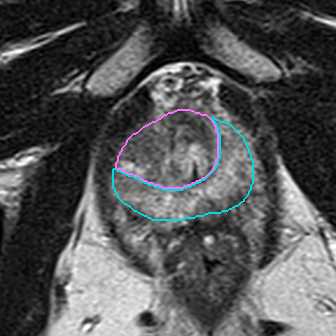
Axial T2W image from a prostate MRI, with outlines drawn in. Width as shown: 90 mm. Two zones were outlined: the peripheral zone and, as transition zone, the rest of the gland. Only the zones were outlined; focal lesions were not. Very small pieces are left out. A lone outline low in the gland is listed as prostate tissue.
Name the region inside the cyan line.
The peripheral zone (PZ).
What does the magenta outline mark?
The transition zone (TZ).
This slice is at the apex.